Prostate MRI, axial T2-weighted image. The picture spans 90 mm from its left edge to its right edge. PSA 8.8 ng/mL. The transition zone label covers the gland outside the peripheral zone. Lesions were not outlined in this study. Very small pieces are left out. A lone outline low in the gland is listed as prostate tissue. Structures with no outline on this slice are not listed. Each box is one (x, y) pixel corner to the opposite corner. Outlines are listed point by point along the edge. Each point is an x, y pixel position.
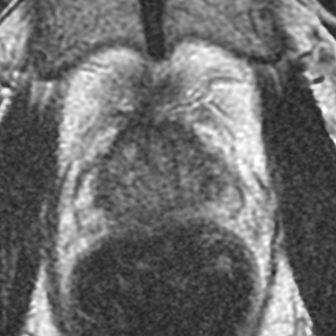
Findings: This slice is at the base. The peripheral zone (PZ) is at outline 208,149 231,169 236,184 233,202 224,214 209,220 149,229 133,235 88,236 84,233 78,214 78,196 84,179 94,170 96,196 102,205 123,213 167,216 203,200 214,188 214,171. The transition zone (TZ) is at box (94, 122) to (214, 216). The gland measures 42 mm transverse by 30 mm anteroposterior on this slice.